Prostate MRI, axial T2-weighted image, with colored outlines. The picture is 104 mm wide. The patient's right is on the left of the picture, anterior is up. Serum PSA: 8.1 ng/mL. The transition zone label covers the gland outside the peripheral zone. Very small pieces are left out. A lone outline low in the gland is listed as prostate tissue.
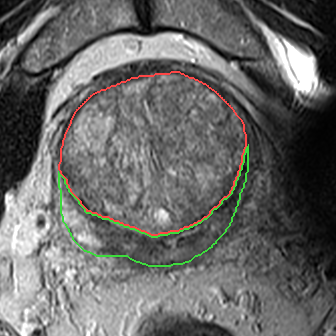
- Green: the peripheral zone (PZ).
- Outlined in red: the transition zone.
This slice is at the mid-gland.